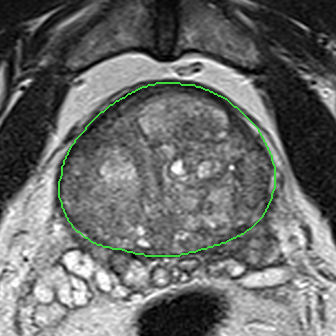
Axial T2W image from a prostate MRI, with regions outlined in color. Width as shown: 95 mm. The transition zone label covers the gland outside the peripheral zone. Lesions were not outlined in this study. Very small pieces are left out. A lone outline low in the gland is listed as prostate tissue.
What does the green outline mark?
The transition zone (TZ).